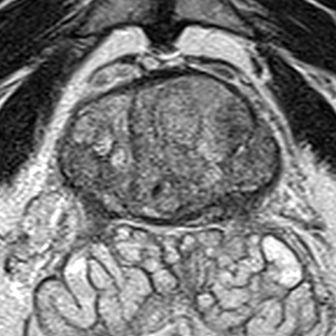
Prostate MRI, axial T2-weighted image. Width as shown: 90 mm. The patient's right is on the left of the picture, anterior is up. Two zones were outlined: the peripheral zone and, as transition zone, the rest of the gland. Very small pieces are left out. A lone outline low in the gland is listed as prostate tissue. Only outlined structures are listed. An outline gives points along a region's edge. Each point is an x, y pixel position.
Transition zone: outline 179,74 216,77 259,113 278,151 268,191 189,225 116,216 75,191 61,145 79,109.